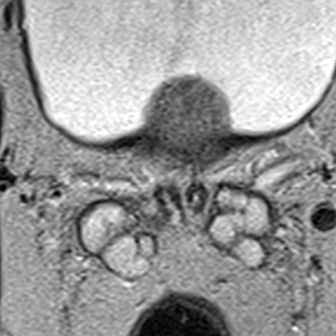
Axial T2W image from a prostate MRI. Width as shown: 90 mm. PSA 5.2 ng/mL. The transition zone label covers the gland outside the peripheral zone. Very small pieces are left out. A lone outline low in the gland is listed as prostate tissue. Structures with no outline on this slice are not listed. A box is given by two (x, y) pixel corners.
Findings: The slice passes through the prostate at the base. Transition zone (TZ): box (153, 82)-(223, 152).